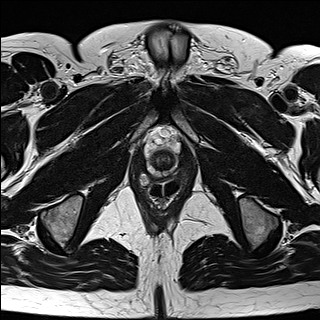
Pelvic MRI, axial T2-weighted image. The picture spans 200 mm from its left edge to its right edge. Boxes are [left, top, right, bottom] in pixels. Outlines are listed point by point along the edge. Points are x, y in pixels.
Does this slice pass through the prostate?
The prostate is not on this slice. The slice is inferior to the prostate apex.